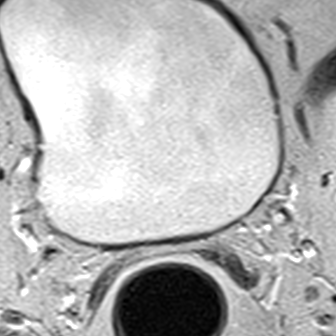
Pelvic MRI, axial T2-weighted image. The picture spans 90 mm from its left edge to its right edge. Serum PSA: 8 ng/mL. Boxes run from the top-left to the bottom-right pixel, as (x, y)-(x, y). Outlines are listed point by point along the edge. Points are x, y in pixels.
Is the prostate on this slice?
No. The slice lies above the base of the gland.